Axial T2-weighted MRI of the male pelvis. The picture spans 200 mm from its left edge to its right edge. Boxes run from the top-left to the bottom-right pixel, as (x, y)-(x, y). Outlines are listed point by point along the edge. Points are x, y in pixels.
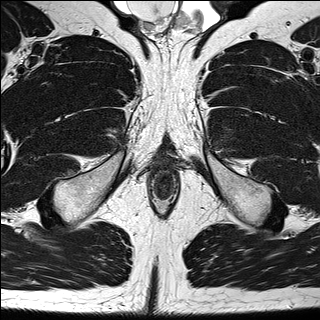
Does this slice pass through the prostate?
No. The slice is inferior to the prostate apex.